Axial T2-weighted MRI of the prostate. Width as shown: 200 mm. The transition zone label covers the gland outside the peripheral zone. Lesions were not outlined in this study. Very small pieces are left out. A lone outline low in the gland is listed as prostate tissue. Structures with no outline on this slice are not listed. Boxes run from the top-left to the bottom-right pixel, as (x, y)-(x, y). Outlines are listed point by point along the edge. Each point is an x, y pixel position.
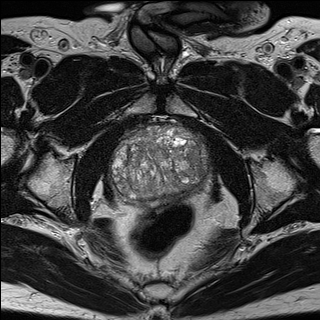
{"peripheral zone (PZ)": "outline (210, 172) (209, 179) (206, 184) (195, 193) (179, 201) (164, 203) (157, 206) (134, 205) (122, 198) (118, 191) (118, 189) (125, 194) (140, 198) (174, 196) (181, 194) (198, 185) (207, 176)", "transition zone": "box (110, 122)-(212, 198)", "gland size": "64 x 53 mm (transverse x anteroposterior)"}